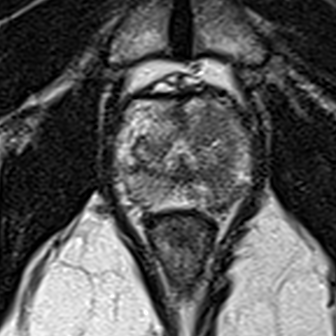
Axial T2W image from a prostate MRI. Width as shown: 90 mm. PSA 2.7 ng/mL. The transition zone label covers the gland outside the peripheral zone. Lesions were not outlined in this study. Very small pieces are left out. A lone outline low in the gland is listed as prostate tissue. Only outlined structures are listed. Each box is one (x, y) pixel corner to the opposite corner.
Findings: Peripheral zone (PZ): box (114, 97) to (250, 209). Position of the transition zone (TZ): box (145, 118) to (224, 172). The gland measures 36 mm transverse by 30 mm anteroposterior on this slice. The transition zone makes up about 25% of the gland's cross-section.